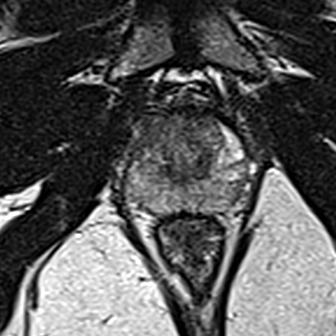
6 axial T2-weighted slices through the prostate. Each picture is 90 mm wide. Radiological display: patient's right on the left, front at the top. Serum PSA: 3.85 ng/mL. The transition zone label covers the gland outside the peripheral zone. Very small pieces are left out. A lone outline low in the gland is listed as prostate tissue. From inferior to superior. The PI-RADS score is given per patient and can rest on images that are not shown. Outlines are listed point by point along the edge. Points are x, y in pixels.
Picture 1, apex. Peripheral zone (PZ): outline (163, 122) (164, 169) (186, 184) (200, 182) (217, 162) (222, 143) (218, 122) (236, 133) (246, 154) (246, 178) (225, 207) (209, 215) (168, 215) (141, 203) (131, 182) (131, 161) (145, 136).
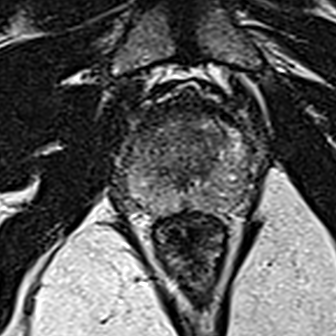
Picture 2, apex. Position of the peripheral zone (PZ): outline (221, 124) (236, 131) (246, 156) (243, 193) (233, 208) (182, 208) (169, 215) (149, 215) (132, 201) (127, 191) (127, 161) (147, 135) (155, 169) (172, 184) (186, 184) (217, 165) (225, 144).
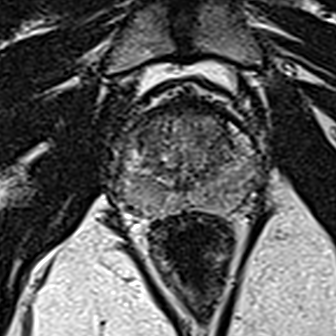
Picture 3, mid-gland. Position of the peripheral zone (PZ): outline (216, 115) (245, 128) (253, 142) (255, 179) (239, 204) (229, 212) (175, 208) (162, 215) (138, 215) (127, 210) (115, 186) (115, 162) (125, 142) (140, 129) (143, 162) (150, 174) (172, 191) (184, 191) (198, 184) (220, 155).
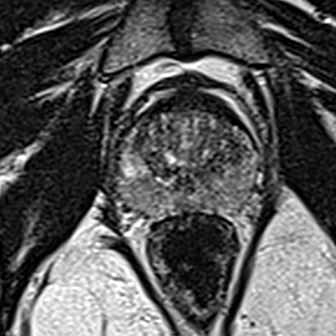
Picture 4, mid-gland. Peripheral zone (PZ): outline (137, 125) (138, 149) (146, 165) (161, 182) (171, 187) (185, 187) (211, 173) (230, 168) (239, 158) (239, 148) (230, 125) (235, 126) (255, 146) (257, 175) (252, 191) (238, 205) (229, 207) (192, 202) (178, 203) (159, 212) (143, 212) (131, 207) (120, 196) (117, 170) (124, 144).
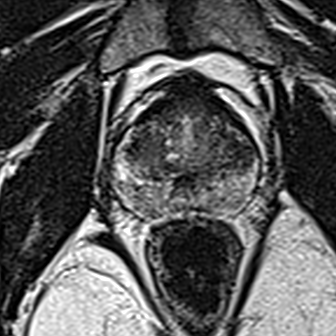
Picture 5. Peripheral zone (PZ): outline (131, 129) (124, 165) (138, 180) (149, 184) (194, 187) (244, 170) (259, 157) (260, 171) (248, 202) (232, 215) (211, 210) (178, 210) (155, 217) (141, 212) (115, 184) (113, 172) (117, 144).
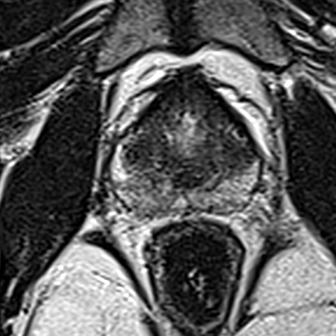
Picture 6. The peripheral zone (PZ) is at outline (124, 141) (127, 167) (149, 184) (166, 189) (213, 187) (242, 170) (257, 155) (255, 186) (241, 205) (224, 212) (191, 208) (167, 215) (152, 215) (137, 210) (120, 196) (110, 175) (113, 154).
- At its widest the gland measures about 39 mm transverse by 31 mm anteroposterior.
- About 50% of the outlined gland is transition zone.
- The peripheral zone accounts for about 50% of the outlined gland volume.
- PI-RADS 3: equivocal for clinically significant cancer.